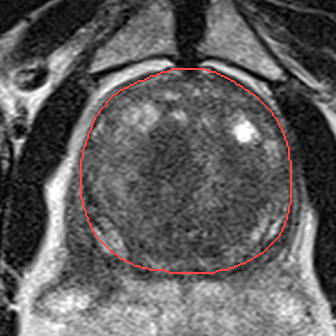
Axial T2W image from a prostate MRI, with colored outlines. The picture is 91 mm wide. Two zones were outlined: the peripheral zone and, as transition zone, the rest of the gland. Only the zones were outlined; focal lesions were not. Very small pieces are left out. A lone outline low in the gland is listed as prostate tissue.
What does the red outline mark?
The transition zone.